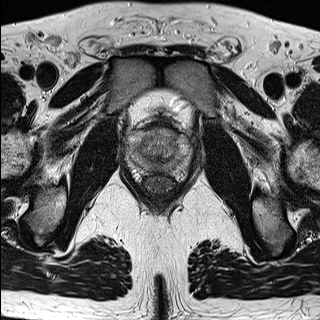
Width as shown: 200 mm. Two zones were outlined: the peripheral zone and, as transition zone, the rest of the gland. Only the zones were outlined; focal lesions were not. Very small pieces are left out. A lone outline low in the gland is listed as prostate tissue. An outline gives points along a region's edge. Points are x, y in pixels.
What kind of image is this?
Axial T2W image from a prostate MRI.
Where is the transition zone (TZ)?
Outline 155,128 177,133 178,151 166,163 148,160 140,153 145,131.
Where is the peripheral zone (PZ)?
Outline 145,131 145,138 141,145 141,152 147,159 158,163 165,163 170,160 178,150 177,134 184,140 186,146 186,154 181,163 176,168 167,172 141,169 131,159 129,145 137,134.